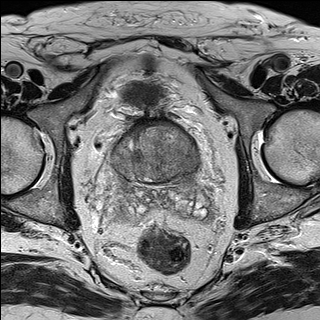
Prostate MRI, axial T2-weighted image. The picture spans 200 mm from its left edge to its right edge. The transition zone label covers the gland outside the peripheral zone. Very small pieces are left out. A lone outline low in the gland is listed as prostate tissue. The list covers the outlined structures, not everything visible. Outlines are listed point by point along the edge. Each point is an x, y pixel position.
Transition zone (TZ): outline 152,122 171,123 191,136 199,154 195,169 178,179 157,184 128,179 118,171 114,150 119,140 131,128.